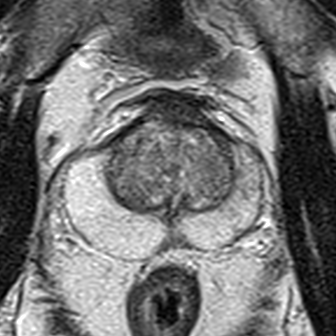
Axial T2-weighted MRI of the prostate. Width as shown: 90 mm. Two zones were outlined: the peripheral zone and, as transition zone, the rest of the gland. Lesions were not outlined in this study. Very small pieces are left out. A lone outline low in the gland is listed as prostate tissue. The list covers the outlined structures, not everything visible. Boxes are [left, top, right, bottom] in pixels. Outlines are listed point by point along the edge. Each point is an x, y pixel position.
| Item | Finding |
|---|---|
| Level | mid-gland |
| Peripheral zone | outline 228,137 259,159 262,203 242,240 212,249 170,249 132,261 89,244 70,222 66,172 78,156 104,144 113,147 105,168 108,185 132,209 204,212 216,207 229,189 |
| Transition zone (TZ) | box [105, 121, 231, 212] |
| Transition zone share | about 45% of the gland's area |
| Peripheral zone signal | hyperintense to the transition zone |